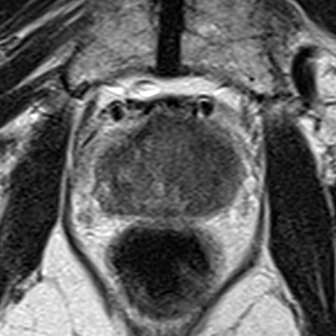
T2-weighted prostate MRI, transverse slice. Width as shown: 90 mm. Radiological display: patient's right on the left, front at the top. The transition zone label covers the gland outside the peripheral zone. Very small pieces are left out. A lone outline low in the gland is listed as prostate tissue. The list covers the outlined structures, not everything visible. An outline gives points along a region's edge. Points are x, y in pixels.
- Level: mid-gland.
- Position of the peripheral zone (PZ): outline 186,117 199,119 210,126 238,156 241,161 241,182 236,192 222,206 208,213 109,213 97,199 97,168 102,158 121,145 115,160 115,179 118,187 127,195 139,199 186,197 205,192 216,184 220,175 216,149 202,139 202,135.
- The transition zone (TZ) is at outline 157,115 187,117 218,148 214,189 150,201 116,189 116,151.
- The gland measures 39 mm transverse by 26 mm anteroposterior on this slice.